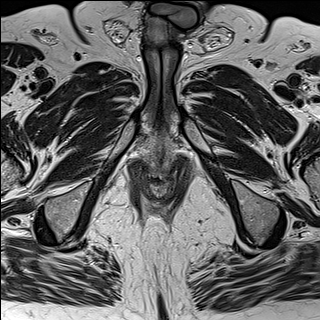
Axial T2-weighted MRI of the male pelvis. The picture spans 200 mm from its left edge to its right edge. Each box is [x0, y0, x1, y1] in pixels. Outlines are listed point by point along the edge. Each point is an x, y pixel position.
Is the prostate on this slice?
This slice does not pass through the prostate. The slice lies below the apex of the gland.